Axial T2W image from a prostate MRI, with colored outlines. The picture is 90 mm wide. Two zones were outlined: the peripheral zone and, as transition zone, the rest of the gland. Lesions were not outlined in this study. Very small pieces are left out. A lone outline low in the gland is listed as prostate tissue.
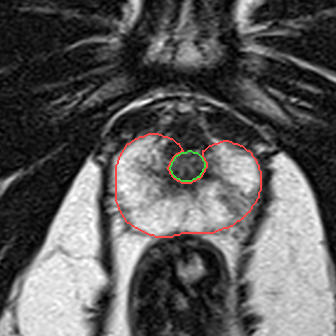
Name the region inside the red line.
The peripheral zone (PZ).
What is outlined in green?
The transition zone.
The slice passes through the prostate at the apex. The gland measures 39 mm transverse by 28 mm anteroposterior on this slice. About 5% of the gland's area here is transition zone. The peripheral zone has higher T2 signal than the transition zone.